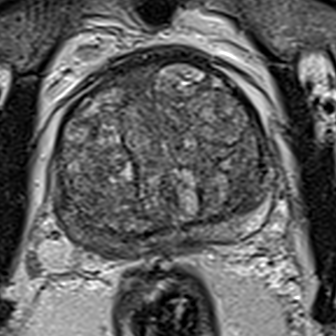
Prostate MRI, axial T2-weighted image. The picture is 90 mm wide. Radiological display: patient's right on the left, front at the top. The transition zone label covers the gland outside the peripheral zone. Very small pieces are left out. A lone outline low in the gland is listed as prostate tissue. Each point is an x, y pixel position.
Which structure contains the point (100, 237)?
The peripheral zone.
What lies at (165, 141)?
The transition zone (TZ).
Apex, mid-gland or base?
Mid-gland.